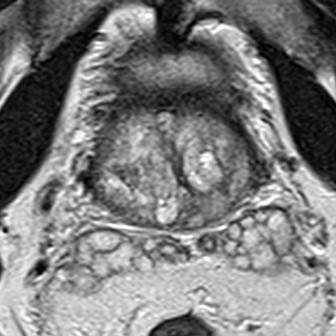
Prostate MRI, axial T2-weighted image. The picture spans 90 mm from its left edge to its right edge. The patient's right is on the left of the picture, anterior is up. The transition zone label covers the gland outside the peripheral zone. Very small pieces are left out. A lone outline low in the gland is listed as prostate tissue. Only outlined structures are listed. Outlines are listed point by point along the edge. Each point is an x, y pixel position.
{"transition zone (TZ)": "outline (160, 93) (223, 112) (250, 147) (248, 194) (211, 223) (139, 221) (114, 210) (95, 186) (92, 158) (108, 122)"}